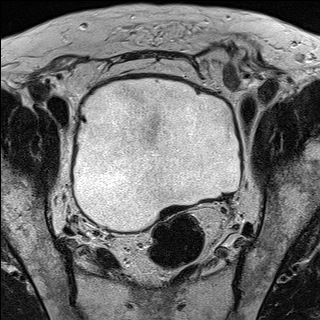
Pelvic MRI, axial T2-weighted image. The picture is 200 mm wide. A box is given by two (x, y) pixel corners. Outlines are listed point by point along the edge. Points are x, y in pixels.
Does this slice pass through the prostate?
This slice does not pass through the prostate. The slice is superior to the prostate base.